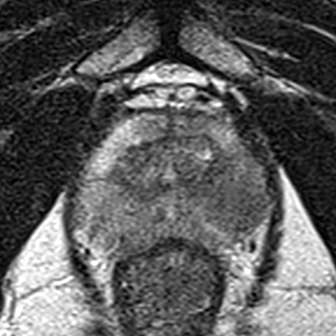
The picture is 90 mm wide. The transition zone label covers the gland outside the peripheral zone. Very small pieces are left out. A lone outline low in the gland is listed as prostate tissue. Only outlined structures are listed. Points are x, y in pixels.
Findings: Prostate MRI, axial T2-weighted image. The peripheral zone is at (217, 216). Position of the transition zone: (182, 166). The transition zone makes up about 25% of the gland's cross-section.